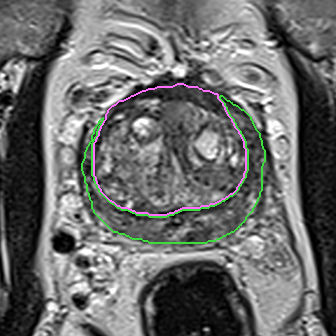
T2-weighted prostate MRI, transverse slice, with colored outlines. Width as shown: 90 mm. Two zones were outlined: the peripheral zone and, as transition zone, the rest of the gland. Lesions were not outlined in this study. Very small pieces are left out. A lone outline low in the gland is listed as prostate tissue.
The green line outlines the peripheral zone. Outlined in magenta: the transition zone.
The gland measures 49 mm transverse by 43 mm anteroposterior on this slice. The transition zone makes up about 70% of the gland's cross-section.